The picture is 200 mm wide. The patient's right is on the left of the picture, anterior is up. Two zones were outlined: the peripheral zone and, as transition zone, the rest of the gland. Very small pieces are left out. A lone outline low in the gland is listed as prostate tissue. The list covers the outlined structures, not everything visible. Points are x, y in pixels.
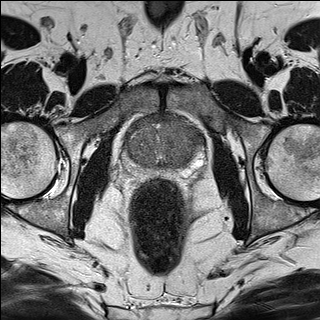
Axial T2-weighted MRI of the prostate. Level: mid-gland. The peripheral zone (PZ) is at (195, 162). The transition zone (TZ) is at (163, 139). The gland measures 51 mm transverse by 41 mm anteroposterior on this slice. About 75% of the gland's area here is transition zone. The peripheral zone is hyperintense to the transition zone.